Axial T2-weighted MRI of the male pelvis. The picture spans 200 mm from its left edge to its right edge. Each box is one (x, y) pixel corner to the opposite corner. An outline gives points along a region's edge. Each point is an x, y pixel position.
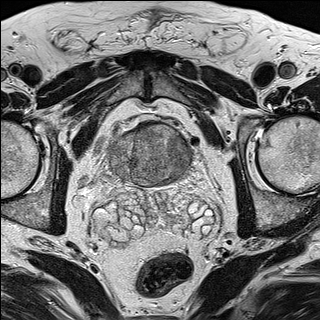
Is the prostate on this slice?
Yes.
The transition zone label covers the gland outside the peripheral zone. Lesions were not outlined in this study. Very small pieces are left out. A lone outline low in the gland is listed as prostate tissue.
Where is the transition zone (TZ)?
Outline 159,124 175,128 186,142 190,159 184,171 173,181 152,186 128,181 117,174 109,161 113,144 130,131.